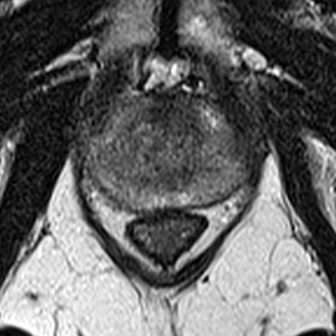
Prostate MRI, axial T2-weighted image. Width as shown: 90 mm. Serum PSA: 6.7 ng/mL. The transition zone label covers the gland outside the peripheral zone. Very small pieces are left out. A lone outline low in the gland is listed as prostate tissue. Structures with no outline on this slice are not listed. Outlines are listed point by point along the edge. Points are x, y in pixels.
{"peripheral zone (PZ)": "outline (133, 102) (144, 102) (145, 107) (125, 131) (122, 159) (127, 171) (140, 184) (169, 189) (189, 181) (197, 173) (206, 154) (206, 141) (191, 116) (195, 102) (224, 118) (232, 129) (241, 157) (239, 183) (207, 205) (150, 210) (118, 205) (94, 178) (92, 145) (106, 121)", "transition zone (TZ)": "outline (148, 99) (191, 101) (205, 134) (205, 161) (180, 187) (139, 185) (121, 160) (124, 130)", "peripheral zone signal": "hyperintense to the transition zone"}